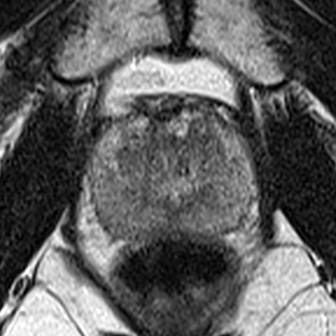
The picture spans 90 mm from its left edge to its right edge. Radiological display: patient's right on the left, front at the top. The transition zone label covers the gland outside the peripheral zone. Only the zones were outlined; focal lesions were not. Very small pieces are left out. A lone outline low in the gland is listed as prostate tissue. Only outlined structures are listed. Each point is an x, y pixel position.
{"study": "T2-weighted prostate MRI, transverse slice", "peripheral zone (PZ)": "(121, 210)", "transition zone (TZ)": "(174, 159)"}